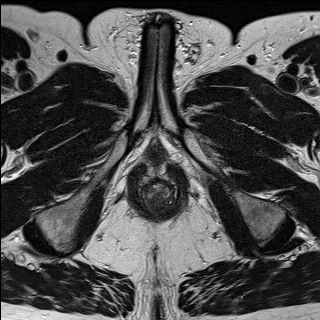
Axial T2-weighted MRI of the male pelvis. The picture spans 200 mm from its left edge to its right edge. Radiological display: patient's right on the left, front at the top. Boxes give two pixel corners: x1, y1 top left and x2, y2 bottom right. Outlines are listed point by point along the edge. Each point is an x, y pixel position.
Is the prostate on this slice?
No. The slice lies below the apex of the gland.